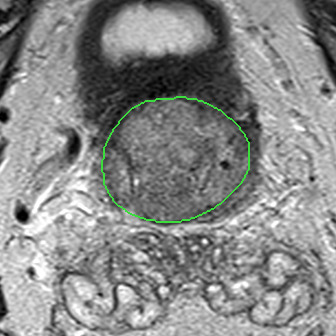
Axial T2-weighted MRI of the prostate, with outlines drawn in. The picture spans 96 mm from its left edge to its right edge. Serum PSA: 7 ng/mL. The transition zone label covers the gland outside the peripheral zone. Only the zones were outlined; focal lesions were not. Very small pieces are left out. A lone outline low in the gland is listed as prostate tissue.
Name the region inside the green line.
The transition zone.